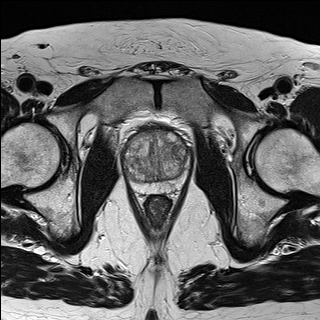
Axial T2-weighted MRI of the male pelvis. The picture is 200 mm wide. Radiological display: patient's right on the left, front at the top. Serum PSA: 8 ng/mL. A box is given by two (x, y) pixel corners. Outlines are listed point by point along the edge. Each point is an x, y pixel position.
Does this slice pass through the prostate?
Yes.
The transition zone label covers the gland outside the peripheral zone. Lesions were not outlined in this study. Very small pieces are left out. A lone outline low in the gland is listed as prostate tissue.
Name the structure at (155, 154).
The transition zone (TZ).
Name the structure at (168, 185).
The peripheral zone.